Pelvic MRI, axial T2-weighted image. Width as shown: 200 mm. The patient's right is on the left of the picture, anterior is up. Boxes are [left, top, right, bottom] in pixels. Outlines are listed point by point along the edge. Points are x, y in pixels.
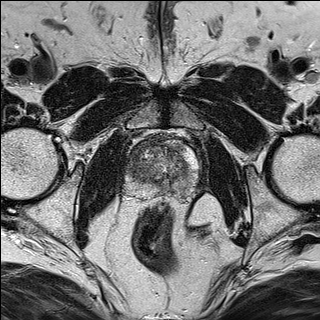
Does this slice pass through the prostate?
Yes.
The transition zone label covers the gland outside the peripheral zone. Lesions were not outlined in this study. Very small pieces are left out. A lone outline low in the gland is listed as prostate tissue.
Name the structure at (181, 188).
The peripheral zone.
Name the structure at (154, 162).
The transition zone (TZ).